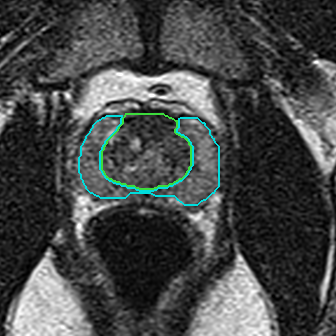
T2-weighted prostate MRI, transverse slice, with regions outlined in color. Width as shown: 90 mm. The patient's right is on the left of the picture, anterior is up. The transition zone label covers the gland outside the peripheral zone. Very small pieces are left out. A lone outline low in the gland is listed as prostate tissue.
Outlines: Cyan: the peripheral zone (PZ). Outlined in green: the transition zone.
The slice passes through the prostate at the mid-gland. The peripheral zone has higher T2 signal than the transition zone.